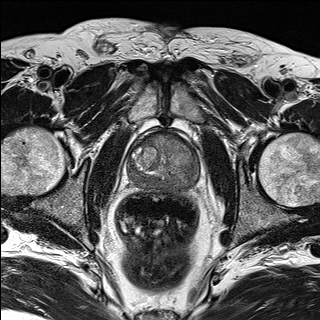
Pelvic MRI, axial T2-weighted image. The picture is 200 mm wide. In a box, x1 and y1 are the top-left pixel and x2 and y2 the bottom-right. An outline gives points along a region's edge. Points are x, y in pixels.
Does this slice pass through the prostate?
Yes.
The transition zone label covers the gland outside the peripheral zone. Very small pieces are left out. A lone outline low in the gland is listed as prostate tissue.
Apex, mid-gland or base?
Mid-gland.
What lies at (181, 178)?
The peripheral zone.
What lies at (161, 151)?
The transition zone.